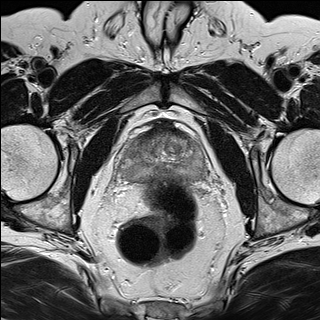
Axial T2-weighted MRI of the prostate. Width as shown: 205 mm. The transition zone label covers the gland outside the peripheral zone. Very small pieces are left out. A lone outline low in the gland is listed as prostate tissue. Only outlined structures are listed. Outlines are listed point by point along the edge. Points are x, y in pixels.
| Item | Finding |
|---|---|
| Level | mid-gland |
| Peripheral zone | outline 186,135 195,141 203,153 205,171 202,178 194,181 175,179 140,182 125,179 120,163 138,138 139,152 145,163 153,166 173,166 184,160 191,151 191,143 |
| Transition zone (TZ) | outline 160,126 184,132 192,142 189,156 179,164 152,167 142,160 137,137 |
| Gland size | 54 x 35 mm (transverse x anteroposterior) |